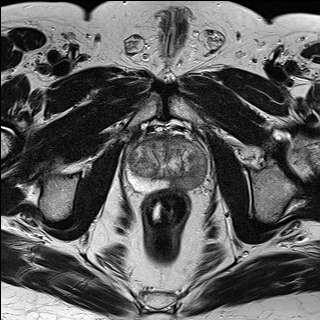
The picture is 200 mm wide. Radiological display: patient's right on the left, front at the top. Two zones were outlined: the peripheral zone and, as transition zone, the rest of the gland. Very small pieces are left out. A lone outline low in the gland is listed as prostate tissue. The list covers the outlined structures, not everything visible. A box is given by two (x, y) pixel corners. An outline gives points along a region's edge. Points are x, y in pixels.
- T2-weighted prostate MRI, transverse slice.
- Position of the peripheral zone (PZ): outline (192, 143) (202, 150) (206, 159) (205, 177) (197, 187) (194, 189) (170, 187) (145, 194) (137, 193) (131, 187) (125, 172) (127, 162) (137, 174) (147, 177) (180, 178) (186, 176) (195, 168) (197, 163) (196, 154).
- Position of the transition zone: box (128, 136)-(197, 178).
- On this slice the prostate is 51 mm wide and 36 mm front to back.